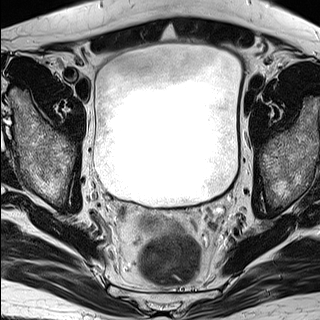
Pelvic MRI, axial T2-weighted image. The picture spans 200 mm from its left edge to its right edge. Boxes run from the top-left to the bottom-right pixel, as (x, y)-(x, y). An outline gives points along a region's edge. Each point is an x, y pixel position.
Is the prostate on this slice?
No. The slice lies above the base of the gland.